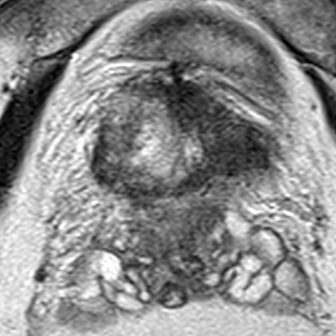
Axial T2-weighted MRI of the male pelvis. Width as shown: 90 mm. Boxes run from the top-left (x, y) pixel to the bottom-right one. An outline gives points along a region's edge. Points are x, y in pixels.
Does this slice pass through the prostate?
Yes.
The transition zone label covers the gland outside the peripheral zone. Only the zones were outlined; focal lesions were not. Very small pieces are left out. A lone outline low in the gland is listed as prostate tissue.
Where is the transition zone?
Outline 141,76 187,83 224,113 232,141 212,174 156,192 112,172 99,117 119,84.
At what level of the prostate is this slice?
Base.